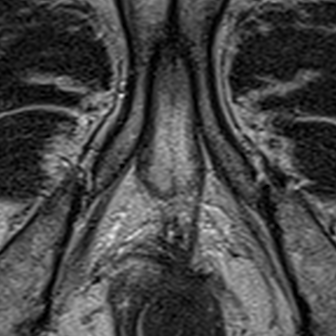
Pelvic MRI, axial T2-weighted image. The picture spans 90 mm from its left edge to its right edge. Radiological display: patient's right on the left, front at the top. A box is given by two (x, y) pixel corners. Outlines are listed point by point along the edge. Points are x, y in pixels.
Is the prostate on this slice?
The prostate is not on this slice. The slice is inferior to the prostate apex.